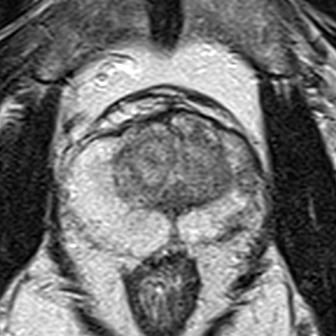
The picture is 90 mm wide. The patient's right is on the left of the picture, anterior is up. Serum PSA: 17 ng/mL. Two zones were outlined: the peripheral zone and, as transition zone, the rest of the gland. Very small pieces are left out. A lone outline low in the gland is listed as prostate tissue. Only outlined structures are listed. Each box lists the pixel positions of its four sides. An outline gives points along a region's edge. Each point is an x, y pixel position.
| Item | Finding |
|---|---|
| Study | Prostate MRI, axial T2-weighted image |
| Peripheral zone (PZ) | outline (211, 123) (243, 138) (257, 175) (245, 214) (224, 233) (207, 242) (168, 242) (144, 254) (125, 254) (97, 242) (75, 221) (68, 199) (70, 169) (90, 144) (114, 132) (122, 144) (115, 162) (117, 187) (131, 205) (178, 216) (222, 198) (231, 185) (229, 167) (215, 148) |
| Transition zone | box left=115, top=114, right=231, bottom=216 |
| Peripheral zone signal | hyperintense to the transition zone |